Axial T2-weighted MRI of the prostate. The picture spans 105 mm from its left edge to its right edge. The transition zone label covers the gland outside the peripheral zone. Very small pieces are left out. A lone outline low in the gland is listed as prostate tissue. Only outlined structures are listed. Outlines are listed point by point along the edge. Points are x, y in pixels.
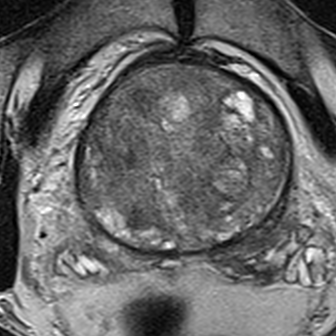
- Position of the transition zone: outline 153,59 204,61 230,72 272,108 290,143 290,177 276,208 248,232 204,251 159,253 115,240 80,196 78,150 95,110 121,76.